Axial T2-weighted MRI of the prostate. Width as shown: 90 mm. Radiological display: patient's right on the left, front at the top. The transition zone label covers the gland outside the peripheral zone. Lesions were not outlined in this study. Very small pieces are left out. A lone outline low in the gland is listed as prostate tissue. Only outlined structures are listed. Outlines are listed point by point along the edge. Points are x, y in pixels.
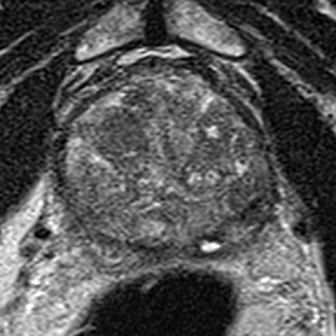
Findings: The slice passes through the prostate at the mid-gland. Position of the peripheral zone (PZ): outline (270, 192) (271, 199) (257, 230) (232, 250) (212, 254) (174, 252) (142, 266) (116, 271) (99, 266) (70, 237) (58, 202) (63, 199) (99, 235) (134, 250) (157, 252) (187, 245) (236, 222) (260, 205). Position of the transition zone (TZ): outline (146, 75) (189, 77) (229, 102) (275, 180) (262, 206) (238, 223) (158, 254) (97, 236) (56, 189) (68, 134) (86, 106). The gland measures 58 mm transverse by 52 mm anteroposterior on this slice. About 85% of the gland's area here is transition zone.